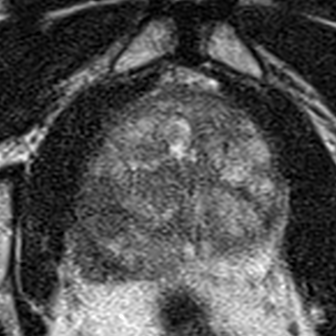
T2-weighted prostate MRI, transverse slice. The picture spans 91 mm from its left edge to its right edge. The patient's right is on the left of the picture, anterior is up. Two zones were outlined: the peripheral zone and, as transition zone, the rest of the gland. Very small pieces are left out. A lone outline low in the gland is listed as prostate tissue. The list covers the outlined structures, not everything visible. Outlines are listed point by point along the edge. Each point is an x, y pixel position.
- Position of the outlined prostate tissue: outline 166,85 220,97 254,118 276,154 278,206 258,240 160,269 93,233 85,175 109,119.